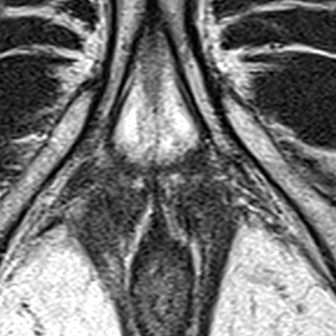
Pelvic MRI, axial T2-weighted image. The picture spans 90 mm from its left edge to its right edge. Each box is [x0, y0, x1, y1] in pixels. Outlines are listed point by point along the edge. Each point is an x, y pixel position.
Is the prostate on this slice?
No. The slice lies below the apex of the gland.